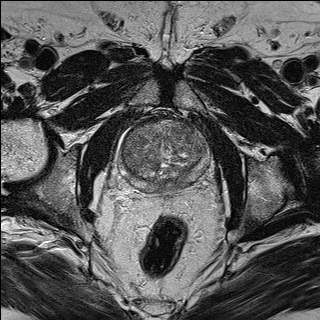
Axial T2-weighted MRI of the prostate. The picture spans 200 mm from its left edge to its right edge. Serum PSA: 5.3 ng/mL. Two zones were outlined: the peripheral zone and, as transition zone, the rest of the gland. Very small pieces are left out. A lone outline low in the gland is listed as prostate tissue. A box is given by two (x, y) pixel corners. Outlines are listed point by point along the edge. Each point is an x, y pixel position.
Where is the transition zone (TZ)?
Box (124, 120)-(204, 180).
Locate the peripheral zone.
Outline (204, 141) (209, 147) (210, 153) (209, 165) (199, 179) (183, 189) (161, 194) (143, 191) (132, 185) (122, 174) (119, 168) (118, 155) (123, 147) (124, 160) (127, 166) (136, 174) (153, 180) (171, 179) (187, 172) (198, 162) (204, 151).